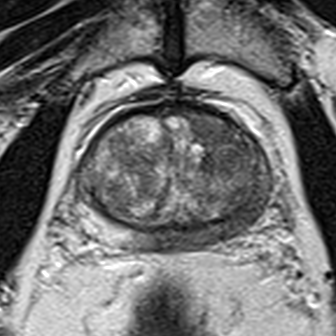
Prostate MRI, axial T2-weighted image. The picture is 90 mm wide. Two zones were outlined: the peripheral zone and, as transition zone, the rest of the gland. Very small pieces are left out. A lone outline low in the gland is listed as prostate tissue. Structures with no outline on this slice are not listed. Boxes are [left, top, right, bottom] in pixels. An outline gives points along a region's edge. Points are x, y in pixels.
Level: mid-gland. Position of the peripheral zone: outline 257,146 268,159 273,174 270,196 261,214 253,222 221,243 197,250 115,248 93,240 77,214 77,187 80,181 109,217 127,224 137,227 185,227 213,222 238,208 252,192 259,164. Position of the transition zone (TZ): box [79, 105, 259, 227]. On this slice the prostate is 53 mm wide and 39 mm front to back.